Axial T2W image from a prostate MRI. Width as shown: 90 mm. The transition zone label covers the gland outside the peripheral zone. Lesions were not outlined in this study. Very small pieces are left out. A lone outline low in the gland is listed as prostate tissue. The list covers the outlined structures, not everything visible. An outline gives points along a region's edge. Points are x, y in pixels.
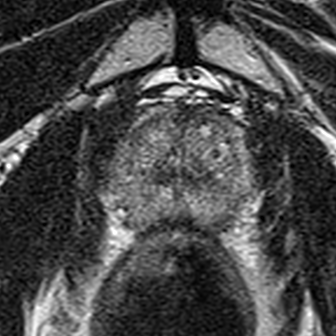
Findings: Position of the peripheral zone: outline 234,127 246,141 249,177 239,201 227,213 211,220 139,220 130,215 118,201 113,191 111,172 119,151 125,158 125,172 135,187 154,195 193,197 215,187 237,169 237,138. Transition zone (TZ): outline 183,110 217,112 235,124 239,171 194,199 133,188 123,137 146,117. About 65% of the gland's area here is transition zone.